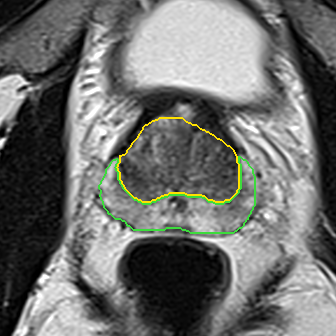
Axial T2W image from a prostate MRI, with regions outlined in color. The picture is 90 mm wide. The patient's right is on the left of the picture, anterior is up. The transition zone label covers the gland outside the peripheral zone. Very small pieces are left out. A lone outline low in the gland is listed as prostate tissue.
Green: the peripheral zone. Outlined in yellow: the transition zone.
The transition zone makes up about 60% of the gland's cross-section. The peripheral zone has higher T2 signal than the transition zone.